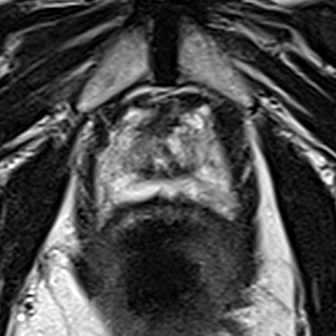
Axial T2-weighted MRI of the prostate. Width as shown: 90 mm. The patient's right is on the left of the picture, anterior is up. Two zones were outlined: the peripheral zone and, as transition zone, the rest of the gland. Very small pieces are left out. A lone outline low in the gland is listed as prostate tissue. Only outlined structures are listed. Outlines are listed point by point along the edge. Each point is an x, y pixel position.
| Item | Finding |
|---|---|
| Level | apex |
| Peripheral zone | outline 179,115 201,120 217,134 226,159 222,186 200,201 113,201 98,182 96,162 105,141 126,120 144,116 126,149 126,160 139,175 165,182 176,180 193,170 197,159 196,135 |
| Transition zone (TZ) | outline 145,114 178,115 197,134 192,173 159,183 131,168 125,148 |
| Transition zone share | about 40% of the gland's area |
| Peripheral zone signal | hyperintense to the transition zone |